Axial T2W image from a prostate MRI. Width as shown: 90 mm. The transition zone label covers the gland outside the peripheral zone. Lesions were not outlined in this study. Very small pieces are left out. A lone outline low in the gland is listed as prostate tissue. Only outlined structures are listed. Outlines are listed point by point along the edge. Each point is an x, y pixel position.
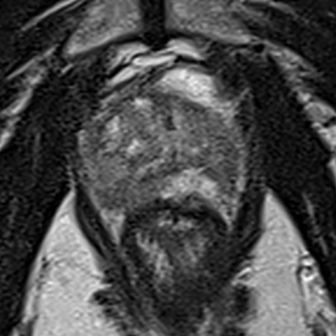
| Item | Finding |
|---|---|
| Outlined prostate tissue | outline 133,90 181,94 237,121 246,141 241,195 225,204 157,197 103,213 83,169 83,142 98,112 |